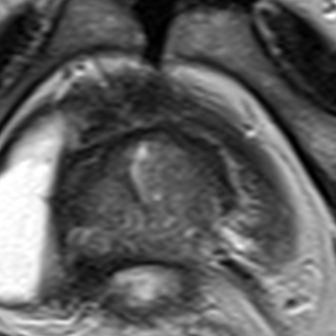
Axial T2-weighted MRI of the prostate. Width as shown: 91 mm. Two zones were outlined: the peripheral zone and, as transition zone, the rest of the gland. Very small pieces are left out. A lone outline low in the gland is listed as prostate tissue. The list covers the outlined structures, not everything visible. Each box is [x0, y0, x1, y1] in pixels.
Level: base. Transition zone (TZ): box [90, 141, 217, 234].